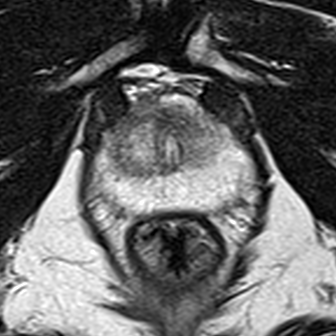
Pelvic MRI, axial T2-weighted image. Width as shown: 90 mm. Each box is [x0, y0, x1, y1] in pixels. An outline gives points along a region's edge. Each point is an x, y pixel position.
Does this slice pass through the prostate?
Yes.
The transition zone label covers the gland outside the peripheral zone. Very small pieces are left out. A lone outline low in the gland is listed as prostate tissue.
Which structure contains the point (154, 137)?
The transition zone.
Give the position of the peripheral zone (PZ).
Outline 164,95 194,100 233,130 244,146 244,180 234,197 216,210 204,214 132,212 118,202 101,175 99,155 115,131 120,131 122,156 141,168 173,168 197,154 202,138 191,117 174,107 145,106.
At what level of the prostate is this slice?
Apex.